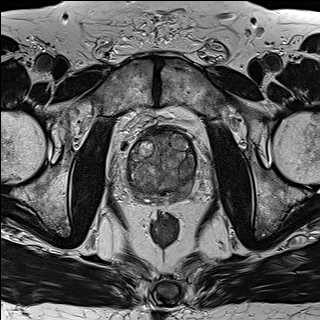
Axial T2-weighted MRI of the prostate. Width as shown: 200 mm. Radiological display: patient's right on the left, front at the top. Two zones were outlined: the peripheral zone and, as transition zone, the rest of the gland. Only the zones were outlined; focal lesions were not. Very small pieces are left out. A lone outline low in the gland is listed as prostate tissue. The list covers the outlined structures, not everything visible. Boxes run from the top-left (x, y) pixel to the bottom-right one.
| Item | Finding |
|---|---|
| Transition zone (TZ) | box (128, 130) to (195, 195) |